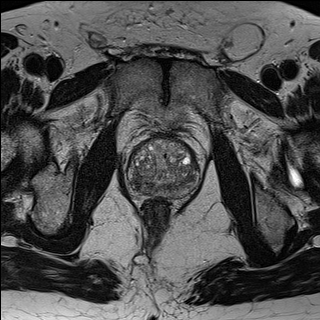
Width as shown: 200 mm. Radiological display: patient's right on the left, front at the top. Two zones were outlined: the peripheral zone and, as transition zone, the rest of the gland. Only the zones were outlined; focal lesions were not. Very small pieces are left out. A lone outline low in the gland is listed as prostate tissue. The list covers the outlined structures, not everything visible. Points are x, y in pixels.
Findings: Prostate MRI, axial T2-weighted image. Level: mid-gland. Position of the peripheral zone (PZ): (175, 191). Transition zone: (161, 162). The gland measures 44 mm transverse by 37 mm anteroposterior on this slice.